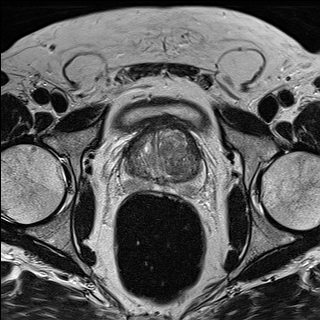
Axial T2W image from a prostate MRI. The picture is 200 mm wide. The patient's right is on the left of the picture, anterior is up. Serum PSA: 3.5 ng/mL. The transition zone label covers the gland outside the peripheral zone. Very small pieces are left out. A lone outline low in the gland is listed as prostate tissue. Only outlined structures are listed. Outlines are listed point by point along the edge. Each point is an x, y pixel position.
This slice is at the mid-gland. The peripheral zone is at outline 129,154 128,163 135,174 142,177 158,177 175,183 189,180 193,176 199,164 199,156 206,165 206,182 201,191 195,195 181,195 159,189 128,191 121,184 121,161. Position of the transition zone (TZ): outline 173,127 187,130 195,142 199,165 193,177 175,183 134,174 128,159 135,143 152,131. About 70% of the gland's area here is transition zone.